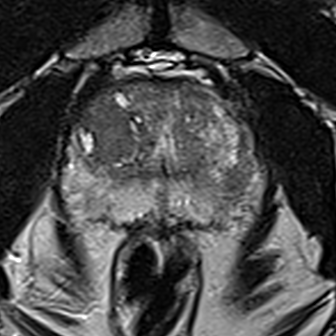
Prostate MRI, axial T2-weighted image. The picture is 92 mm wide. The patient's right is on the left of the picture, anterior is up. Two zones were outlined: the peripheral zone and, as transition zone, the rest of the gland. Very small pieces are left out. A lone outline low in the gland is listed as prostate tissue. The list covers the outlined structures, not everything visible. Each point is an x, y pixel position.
Position of the peripheral zone: (193, 201). Transition zone (TZ): (133, 132). About 55% of the gland's area here is transition zone.